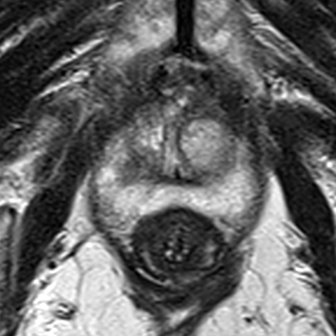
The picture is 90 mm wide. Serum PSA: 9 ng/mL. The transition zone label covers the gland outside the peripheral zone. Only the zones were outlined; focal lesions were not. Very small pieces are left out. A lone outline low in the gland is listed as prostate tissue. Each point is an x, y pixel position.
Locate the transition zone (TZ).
(174, 138).
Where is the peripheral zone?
(123, 184).
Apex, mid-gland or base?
Apex.
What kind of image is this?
Axial T2-weighted MRI of the prostate.